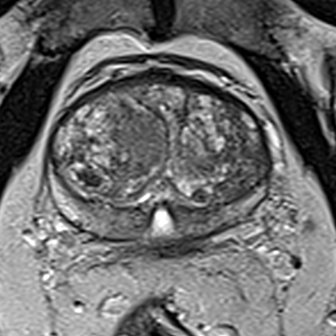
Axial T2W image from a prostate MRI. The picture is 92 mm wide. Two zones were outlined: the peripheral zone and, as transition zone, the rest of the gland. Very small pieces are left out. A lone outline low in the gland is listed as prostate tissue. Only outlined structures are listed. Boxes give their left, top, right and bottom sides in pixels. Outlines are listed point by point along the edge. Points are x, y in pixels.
This slice is at the mid-gland. The peripheral zone (PZ) is at outline (49, 155) (60, 176) (82, 198) (129, 209) (154, 203) (207, 207) (235, 200) (253, 191) (267, 178) (268, 188) (263, 200) (245, 216) (204, 235) (184, 239) (169, 209) (159, 207) (151, 219) (151, 230) (144, 237) (106, 239) (91, 235) (62, 218) (51, 198) (46, 169). The transition zone is at box left=49, top=79, right=270, bottom=209. On this slice the prostate is 61 mm wide and 44 mm front to back.